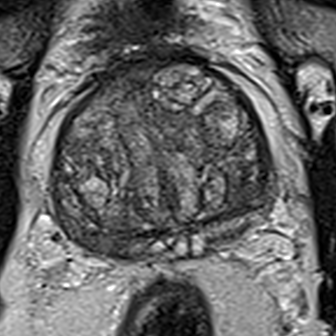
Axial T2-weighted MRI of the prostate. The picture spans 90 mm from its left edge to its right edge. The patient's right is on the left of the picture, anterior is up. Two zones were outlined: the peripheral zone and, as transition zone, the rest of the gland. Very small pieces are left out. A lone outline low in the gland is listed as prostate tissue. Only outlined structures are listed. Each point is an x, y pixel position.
This slice is at the mid-gland. Position of the peripheral zone: (202, 242). The transition zone (TZ) is at (159, 148).